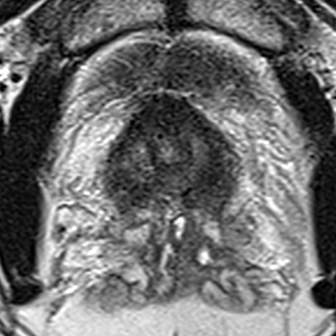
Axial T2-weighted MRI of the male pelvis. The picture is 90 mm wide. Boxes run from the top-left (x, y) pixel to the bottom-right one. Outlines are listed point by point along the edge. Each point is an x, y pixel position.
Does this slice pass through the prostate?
Yes.
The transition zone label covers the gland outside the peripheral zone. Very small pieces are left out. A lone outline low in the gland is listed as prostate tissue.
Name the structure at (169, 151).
The transition zone (TZ).
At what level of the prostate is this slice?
Base.
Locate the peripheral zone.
Outline 163,93 208,107 252,148 257,182 237,211 220,219 124,212 99,194 94,163 107,139, with a gap at outline 160,99 185,105 222,137 229,175 211,200 130,200 115,189 115,151.